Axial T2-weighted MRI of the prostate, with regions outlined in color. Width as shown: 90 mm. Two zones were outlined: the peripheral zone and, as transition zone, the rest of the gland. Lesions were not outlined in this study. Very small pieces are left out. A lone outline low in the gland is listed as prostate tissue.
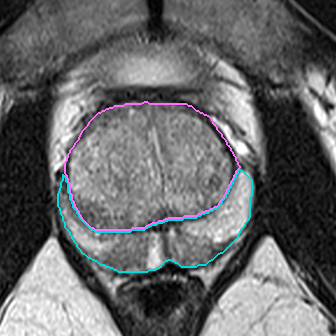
- The cyan line outlines the peripheral zone (PZ).
- Outlined in magenta: the transition zone (TZ).
Level: mid-gland. On this slice the prostate is 53 mm wide and 46 mm front to back.